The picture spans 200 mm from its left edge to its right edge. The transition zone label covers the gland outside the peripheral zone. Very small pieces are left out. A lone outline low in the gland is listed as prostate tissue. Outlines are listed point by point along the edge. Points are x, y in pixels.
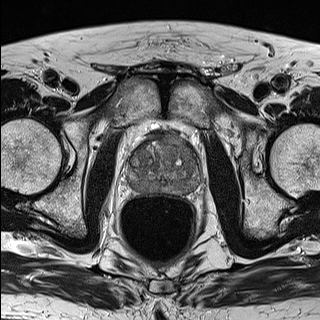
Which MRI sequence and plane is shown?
Prostate MRI, axial T2-weighted image.
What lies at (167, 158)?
The transition zone.
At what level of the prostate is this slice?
Mid-gland.
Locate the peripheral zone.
Outline (129, 161) (132, 167) (142, 177) (164, 181) (189, 177) (196, 169) (198, 164) (200, 182) (197, 188) (185, 194) (136, 191) (131, 188) (128, 181).